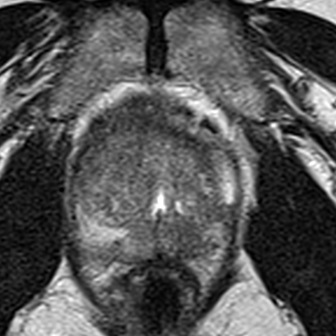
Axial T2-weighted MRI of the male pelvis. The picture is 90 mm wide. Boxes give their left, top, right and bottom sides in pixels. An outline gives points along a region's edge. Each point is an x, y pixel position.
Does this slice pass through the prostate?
Yes.
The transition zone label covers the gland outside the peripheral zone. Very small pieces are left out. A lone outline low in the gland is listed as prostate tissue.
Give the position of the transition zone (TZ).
Outline (126, 120) (180, 122) (211, 148) (220, 182) (202, 215) (129, 227) (90, 209) (83, 157).
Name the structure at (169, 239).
The peripheral zone (PZ).
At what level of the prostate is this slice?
Apex.